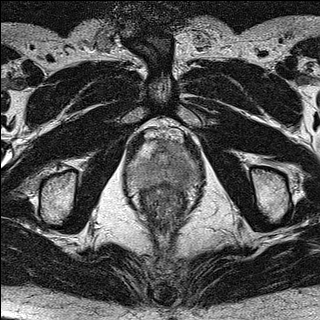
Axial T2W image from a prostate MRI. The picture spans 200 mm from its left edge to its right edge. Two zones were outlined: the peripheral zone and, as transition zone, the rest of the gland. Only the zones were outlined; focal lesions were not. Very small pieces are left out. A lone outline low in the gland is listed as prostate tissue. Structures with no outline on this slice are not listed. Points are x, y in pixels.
{"peripheral zone": "(142, 172)", "transition zone": "(160, 156)", "transition zone share": "about 10% of the gland's area"}